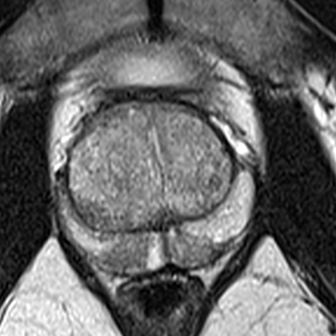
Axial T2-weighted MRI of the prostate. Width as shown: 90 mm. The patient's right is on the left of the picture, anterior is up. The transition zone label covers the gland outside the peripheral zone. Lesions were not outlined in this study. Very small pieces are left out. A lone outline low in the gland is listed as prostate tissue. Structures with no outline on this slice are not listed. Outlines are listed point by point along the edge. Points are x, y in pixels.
- The slice passes through the prostate at the mid-gland.
- Position of the peripheral zone (PZ): outline 239,169 253,180 251,218 223,254 197,268 169,261 148,273 118,273 100,266 81,254 57,207 63,174 74,207 92,229 144,229 216,208.
- Position of the transition zone: outline 144,100 187,102 210,114 243,168 210,213 95,233 70,200 66,154 97,111.
- About 65% of the gland's area here is transition zone.